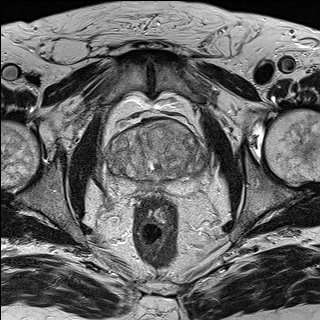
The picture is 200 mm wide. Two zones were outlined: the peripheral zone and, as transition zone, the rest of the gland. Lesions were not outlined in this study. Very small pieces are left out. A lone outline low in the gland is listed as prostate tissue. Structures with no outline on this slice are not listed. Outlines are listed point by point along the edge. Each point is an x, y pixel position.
{"study": "Axial T2W image from a prostate MRI", "level": "mid-gland", "peripheral zone": "outline 207,164 206,176 201,187 187,195 163,191 124,191 112,183 106,172 106,167 117,176 136,181 170,181 196,173", "transition zone (TZ)": "outline 155,119 170,119 188,128 205,153 206,166 197,173 171,181 135,181 112,174 106,167 112,141 125,130", "gland size": "63 x 48 mm (transverse x anteroposterior)", "transition zone share": "about 80% of the gland's area"}